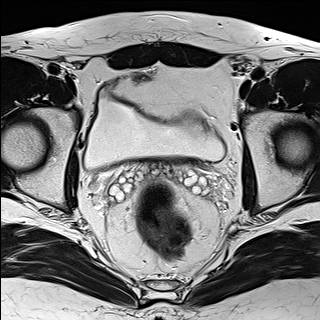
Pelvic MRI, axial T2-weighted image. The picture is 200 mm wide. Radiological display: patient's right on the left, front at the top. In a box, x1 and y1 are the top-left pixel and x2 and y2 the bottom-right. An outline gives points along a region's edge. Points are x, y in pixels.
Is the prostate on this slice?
No. The slice lies above the base of the gland.